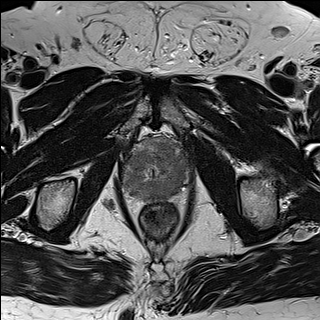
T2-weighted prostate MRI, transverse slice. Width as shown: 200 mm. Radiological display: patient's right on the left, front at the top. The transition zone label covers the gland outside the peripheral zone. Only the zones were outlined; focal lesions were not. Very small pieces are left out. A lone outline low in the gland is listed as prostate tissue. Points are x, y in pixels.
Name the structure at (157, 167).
The prostate.